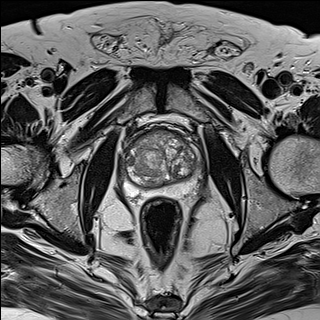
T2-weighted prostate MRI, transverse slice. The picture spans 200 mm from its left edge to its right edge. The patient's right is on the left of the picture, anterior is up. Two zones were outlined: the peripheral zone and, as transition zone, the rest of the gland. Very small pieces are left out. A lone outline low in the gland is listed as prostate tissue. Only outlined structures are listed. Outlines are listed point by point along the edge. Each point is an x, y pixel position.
{"peripheral zone (PZ)": "outline (190, 142) (194, 144) (200, 156) (200, 173) (196, 186) (187, 195) (182, 198) (173, 198) (162, 195) (155, 197) (147, 196) (129, 197) (126, 195) (123, 189) (125, 177) (128, 177) (132, 184) (139, 187) (148, 188) (156, 188) (187, 179) (192, 174) (197, 164) (197, 157)", "transition zone": "outline (160, 128) (188, 140) (196, 153) (197, 165) (192, 175) (181, 182) (157, 188) (133, 185) (122, 176) (128, 150) (141, 135)", "transition zone share": "about 75% of the gland's area", "peripheral zone signal": "hyperintense to the transition zone"}